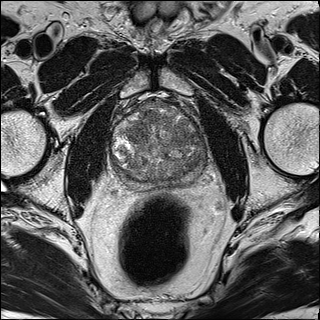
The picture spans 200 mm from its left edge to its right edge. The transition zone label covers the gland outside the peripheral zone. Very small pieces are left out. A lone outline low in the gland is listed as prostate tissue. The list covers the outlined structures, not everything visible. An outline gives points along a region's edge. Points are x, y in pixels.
- Prostate MRI, axial T2-weighted image.
- This slice is at the mid-gland.
- The peripheral zone is at outline 200,138 204,143 206,152 204,169 195,181 184,187 177,188 168,186 160,190 154,191 148,190 141,192 131,190 123,185 120,181 111,162 110,155 113,146 113,154 115,161 119,168 127,175 140,181 152,181 158,179 174,180 190,172 197,164 201,152.
- Transition zone: outline 149,102 175,106 200,133 200,161 191,173 178,180 139,182 123,174 114,162 115,127.
- The gland measures 60 mm transverse by 56 mm anteroposterior on this slice.
- The transition zone makes up about 85% of the gland's cross-section.